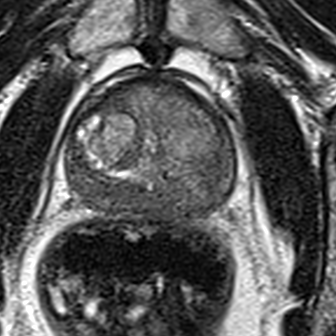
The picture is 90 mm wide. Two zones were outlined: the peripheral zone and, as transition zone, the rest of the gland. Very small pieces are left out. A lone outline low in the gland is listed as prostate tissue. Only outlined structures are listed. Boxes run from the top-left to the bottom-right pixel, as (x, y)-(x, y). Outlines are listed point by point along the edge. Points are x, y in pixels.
Findings: Prostate MRI, axial T2-weighted image. The slice passes through the prostate at the mid-gland. Position of the peripheral zone (PZ): outline (213, 122) (227, 149) (227, 172) (219, 198) (202, 212) (182, 217) (92, 212) (70, 180) (68, 145) (74, 134) (75, 152) (85, 167) (100, 175) (120, 175) (187, 163) (203, 150). The transition zone is at box (75, 81)-(213, 175).